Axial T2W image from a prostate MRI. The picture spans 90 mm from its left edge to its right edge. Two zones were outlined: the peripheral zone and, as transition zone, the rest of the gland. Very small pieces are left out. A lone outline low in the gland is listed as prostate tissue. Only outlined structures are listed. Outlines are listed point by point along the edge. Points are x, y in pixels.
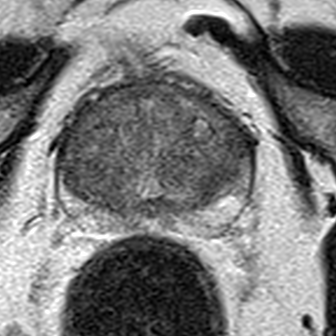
Peripheral zone: outline (250, 151) (248, 201) (227, 227) (213, 234) (186, 232) (165, 225) (133, 225) (122, 230) (96, 230) (80, 222) (66, 208) (61, 197) (60, 177) (70, 188) (103, 211) (167, 213) (200, 206) (220, 191) (223, 183) (239, 167). The transition zone (TZ) is at outline (139, 81) (198, 92) (245, 131) (252, 150) (212, 203) (113, 215) (60, 182) (64, 135) (81, 109). The gland measures 51 mm transverse by 41 mm anteroposterior on this slice. The peripheral zone is hyperintense to the transition zone.